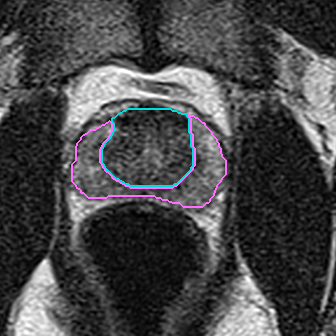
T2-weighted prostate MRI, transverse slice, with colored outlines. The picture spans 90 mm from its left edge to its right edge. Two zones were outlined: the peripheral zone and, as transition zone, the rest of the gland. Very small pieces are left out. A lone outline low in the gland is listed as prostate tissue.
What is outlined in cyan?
The transition zone (TZ).
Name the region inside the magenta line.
The peripheral zone.
Level: mid-gland. The gland measures 42 mm transverse by 27 mm anteroposterior on this slice. The peripheral zone is hyperintense to the transition zone.